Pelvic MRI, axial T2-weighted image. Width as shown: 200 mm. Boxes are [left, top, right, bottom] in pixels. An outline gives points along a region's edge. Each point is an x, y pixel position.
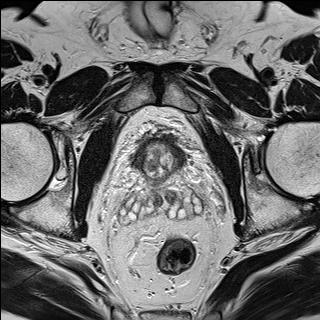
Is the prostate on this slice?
Yes.
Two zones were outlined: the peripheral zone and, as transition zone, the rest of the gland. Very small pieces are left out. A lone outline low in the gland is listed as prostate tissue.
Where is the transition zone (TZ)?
Box [138, 139, 178, 178].